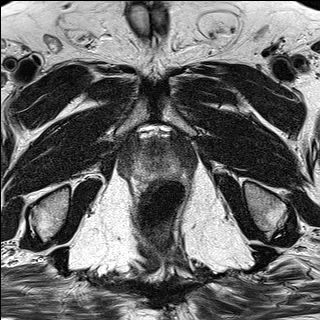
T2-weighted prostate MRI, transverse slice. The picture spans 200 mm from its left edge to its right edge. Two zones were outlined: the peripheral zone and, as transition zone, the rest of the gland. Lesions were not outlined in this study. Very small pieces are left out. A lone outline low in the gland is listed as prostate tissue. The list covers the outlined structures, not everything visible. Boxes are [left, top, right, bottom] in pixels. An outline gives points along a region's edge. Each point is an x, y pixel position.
{"peripheral zone": "outline 142,142 144,146 142,153 142,162 146,166 154,170 164,169 169,164 166,157 166,149 172,145 182,163 182,173 176,177 163,177 152,180 144,180 140,178 133,169 132,157 136,148", "transition zone": "box [142, 138, 171, 170]", "gland size": "31 x 26 mm (transverse x anteroposterior)", "peripheral zone signal": "hyperintense to the transition zone"}